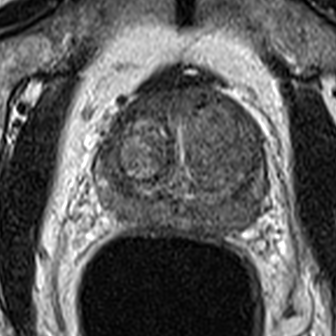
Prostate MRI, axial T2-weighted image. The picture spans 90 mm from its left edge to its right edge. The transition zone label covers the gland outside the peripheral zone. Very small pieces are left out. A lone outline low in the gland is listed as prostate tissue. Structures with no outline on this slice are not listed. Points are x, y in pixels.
Level: mid-gland. The peripheral zone is at (176, 215). Position of the transition zone: (190, 144). The gland measures 46 mm transverse by 39 mm anteroposterior on this slice. About 75% of the gland's area here is transition zone.